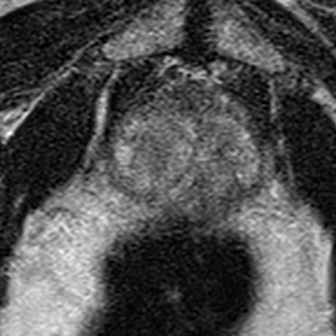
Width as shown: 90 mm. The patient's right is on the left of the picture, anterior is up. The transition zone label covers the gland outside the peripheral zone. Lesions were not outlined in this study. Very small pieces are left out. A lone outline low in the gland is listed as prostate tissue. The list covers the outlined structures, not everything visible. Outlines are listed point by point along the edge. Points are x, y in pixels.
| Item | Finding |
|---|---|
| Study | T2-weighted prostate MRI, transverse slice |
| Peripheral zone (PZ) | outline 107,152 110,170 121,188 139,202 179,218 145,223 117,216 94,191 94,170 |
| Transition zone (TZ) | outline 178,83 243,100 272,143 266,184 204,222 137,204 107,171 120,112 |
| Transition zone share | about 90% of the gland's area |